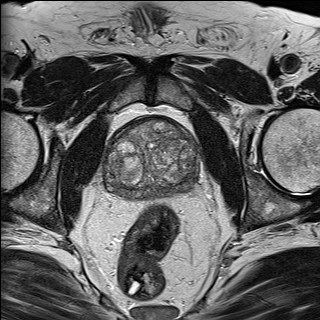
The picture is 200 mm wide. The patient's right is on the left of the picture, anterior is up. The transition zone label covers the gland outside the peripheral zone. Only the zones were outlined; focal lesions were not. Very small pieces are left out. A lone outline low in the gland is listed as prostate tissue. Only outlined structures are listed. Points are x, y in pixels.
Axial T2W image from a prostate MRI. The slice passes through the prostate at the mid-gland. The peripheral zone is at (146, 192). Position of the transition zone (TZ): (149, 151).